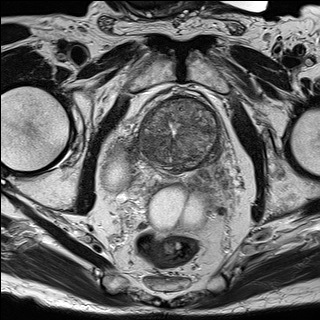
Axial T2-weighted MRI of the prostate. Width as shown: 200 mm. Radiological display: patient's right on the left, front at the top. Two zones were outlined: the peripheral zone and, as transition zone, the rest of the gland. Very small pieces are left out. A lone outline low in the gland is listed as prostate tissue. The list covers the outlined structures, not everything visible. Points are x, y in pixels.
Findings: Position of the transition zone (TZ): (180, 133).